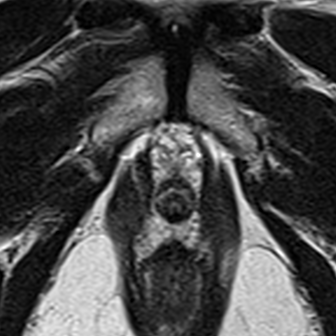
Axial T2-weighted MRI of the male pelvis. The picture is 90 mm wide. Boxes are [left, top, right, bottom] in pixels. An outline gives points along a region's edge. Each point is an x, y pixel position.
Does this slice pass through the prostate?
The prostate is not on this slice. The slice is inferior to the prostate apex.